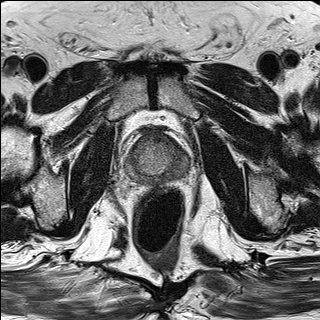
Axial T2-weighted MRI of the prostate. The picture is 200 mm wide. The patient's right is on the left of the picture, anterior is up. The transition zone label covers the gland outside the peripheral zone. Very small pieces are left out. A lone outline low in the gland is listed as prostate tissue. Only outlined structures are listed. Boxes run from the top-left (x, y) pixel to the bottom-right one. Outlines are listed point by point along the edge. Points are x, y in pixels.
Findings: The slice passes through the prostate at the mid-gland. Position of the peripheral zone: outline 135,143 134,147 135,166 142,175 160,176 165,174 173,165 174,148 176,144 188,155 189,167 186,174 182,177 158,184 147,184 129,179 124,172 124,162 130,148. Transition zone (TZ): box (134, 133) to (177, 176). The gland measures 41 mm transverse by 32 mm anteroposterior on this slice.